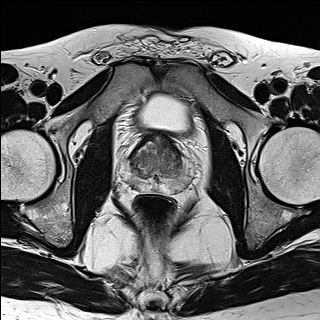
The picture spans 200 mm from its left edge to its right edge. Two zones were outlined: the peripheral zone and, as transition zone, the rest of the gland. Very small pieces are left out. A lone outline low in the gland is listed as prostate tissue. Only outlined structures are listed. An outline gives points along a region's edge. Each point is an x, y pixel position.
Findings: Prostate MRI, axial T2-weighted image. This slice is at the mid-gland. Position of the peripheral zone (PZ): outline 181,155 187,157 194,165 194,176 186,189 180,193 166,194 153,191 139,192 127,183 122,175 123,167 132,158 131,169 138,178 145,180 152,176 160,176 175,180 178,179 183,172. Position of the transition zone: outline 147,142 167,143 181,155 183,173 179,179 153,176 141,180 133,174 131,159. On this slice the prostate is 45 mm wide and 33 mm front to back. The peripheral zone has higher T2 signal than the transition zone.